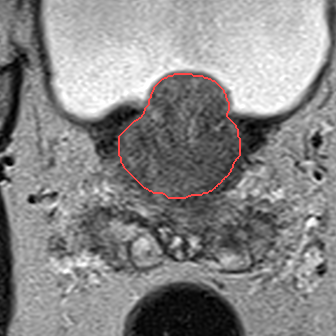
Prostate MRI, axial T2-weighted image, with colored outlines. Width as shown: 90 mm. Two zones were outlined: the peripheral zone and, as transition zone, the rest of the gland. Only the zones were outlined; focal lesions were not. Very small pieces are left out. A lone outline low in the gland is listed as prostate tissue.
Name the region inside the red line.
The transition zone.
This slice is at the base.